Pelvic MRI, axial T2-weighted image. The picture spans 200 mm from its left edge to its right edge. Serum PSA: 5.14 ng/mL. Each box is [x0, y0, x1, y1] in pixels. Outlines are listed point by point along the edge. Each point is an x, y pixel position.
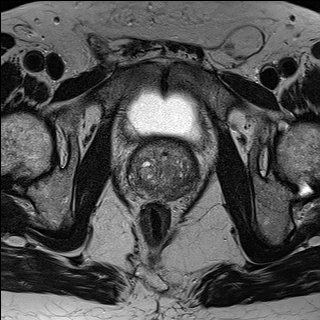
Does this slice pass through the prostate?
Yes.
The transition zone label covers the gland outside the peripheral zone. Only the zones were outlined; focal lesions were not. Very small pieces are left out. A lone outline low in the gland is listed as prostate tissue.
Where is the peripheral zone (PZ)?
Outline 130,165 134,174 139,179 153,186 175,186 185,180 194,170 193,180 188,190 179,198 168,199 160,196 146,197 138,193 133,188 129,177.
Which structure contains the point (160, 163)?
The transition zone.